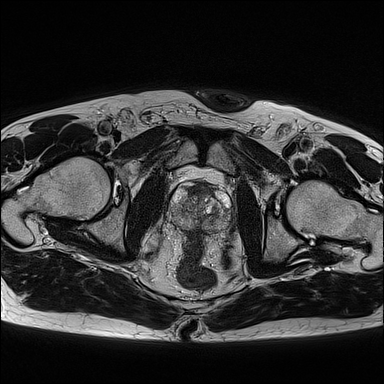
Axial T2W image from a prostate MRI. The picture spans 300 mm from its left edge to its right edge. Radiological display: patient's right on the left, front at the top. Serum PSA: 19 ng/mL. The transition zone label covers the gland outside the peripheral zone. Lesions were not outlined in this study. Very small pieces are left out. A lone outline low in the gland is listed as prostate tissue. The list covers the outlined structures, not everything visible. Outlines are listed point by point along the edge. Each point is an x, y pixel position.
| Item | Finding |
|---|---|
| Level | mid-gland |
| Peripheral zone | outline (183, 188) (187, 188) (188, 192) (182, 200) (183, 207) (192, 216) (198, 218) (203, 218) (215, 213) (218, 209) (218, 202) (214, 198) (214, 191) (215, 189) (225, 192) (231, 201) (229, 223) (216, 231) (201, 231) (194, 228) (184, 229) (177, 226) (172, 220) (170, 204) (173, 195) |
| Transition zone (TZ) | outline (200, 185) (215, 189) (214, 197) (218, 201) (217, 212) (204, 218) (191, 216) (182, 205) (187, 187) |
| Transition zone share | about 40% of the gland's area |
| Peripheral zone signal | hyperintense to the transition zone |